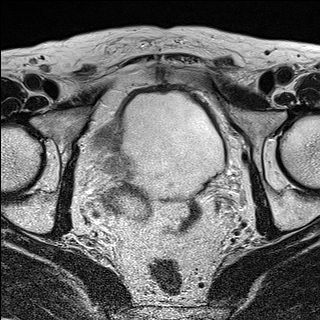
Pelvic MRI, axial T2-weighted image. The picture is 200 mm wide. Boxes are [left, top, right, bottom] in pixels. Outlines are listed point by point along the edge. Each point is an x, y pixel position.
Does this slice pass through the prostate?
No. The slice is superior to the prostate base.